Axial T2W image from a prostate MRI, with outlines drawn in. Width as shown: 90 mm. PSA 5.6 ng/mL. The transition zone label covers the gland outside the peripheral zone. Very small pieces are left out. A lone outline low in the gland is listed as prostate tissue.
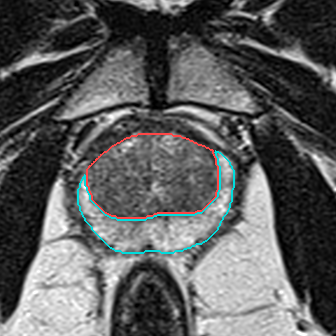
Outlines: The cyan line outlines the peripheral zone. Outlined in red: the transition zone.
About 60% of the gland's area here is transition zone. The peripheral zone has higher T2 signal than the transition zone.